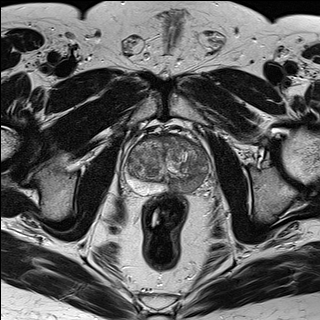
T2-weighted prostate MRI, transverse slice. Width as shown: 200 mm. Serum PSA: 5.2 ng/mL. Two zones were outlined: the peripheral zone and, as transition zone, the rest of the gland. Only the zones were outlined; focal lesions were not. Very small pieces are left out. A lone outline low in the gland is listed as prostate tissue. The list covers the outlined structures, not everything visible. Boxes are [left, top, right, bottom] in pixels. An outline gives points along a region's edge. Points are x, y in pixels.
Findings: Position of the peripheral zone (PZ): outline 191,143 197,144 203,149 209,162 207,174 198,188 188,193 165,192 149,196 141,196 133,191 126,182 124,168 128,159 129,170 134,175 143,179 174,180 190,177 195,174 199,168 198,157. The transition zone (TZ) is at box [127, 135, 199, 180]. On this slice the prostate is 53 mm wide and 38 mm front to back. About 65% of the gland's area here is transition zone.